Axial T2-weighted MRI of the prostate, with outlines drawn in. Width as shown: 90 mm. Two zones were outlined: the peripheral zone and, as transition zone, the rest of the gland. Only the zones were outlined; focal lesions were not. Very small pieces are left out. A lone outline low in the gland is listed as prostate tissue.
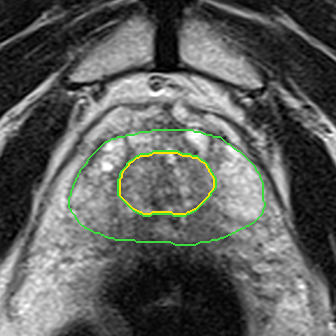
Outlines: Green: the peripheral zone (PZ). Outlined in yellow: the transition zone (TZ).
Level: mid-gland. The gland measures 53 mm transverse by 31 mm anteroposterior on this slice. About 25% of the gland's area here is transition zone.